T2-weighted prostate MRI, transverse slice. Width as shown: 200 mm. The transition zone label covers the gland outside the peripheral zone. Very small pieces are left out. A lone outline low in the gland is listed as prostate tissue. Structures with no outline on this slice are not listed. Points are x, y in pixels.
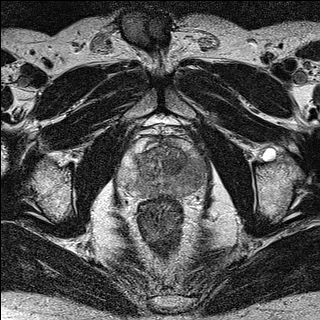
- The peripheral zone (PZ) is at (185, 181).
- The transition zone is at (157, 160).
- On this slice the prostate is 56 mm wide and 38 mm front to back.
- About 30% of the gland's area here is transition zone.